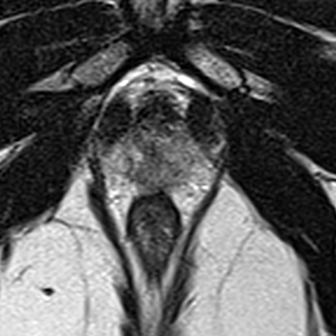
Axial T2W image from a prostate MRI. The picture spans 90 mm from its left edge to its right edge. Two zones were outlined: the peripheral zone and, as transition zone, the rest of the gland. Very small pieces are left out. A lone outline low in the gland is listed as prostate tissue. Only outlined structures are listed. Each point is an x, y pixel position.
- Level: apex.
- Peripheral zone (PZ): (154, 157).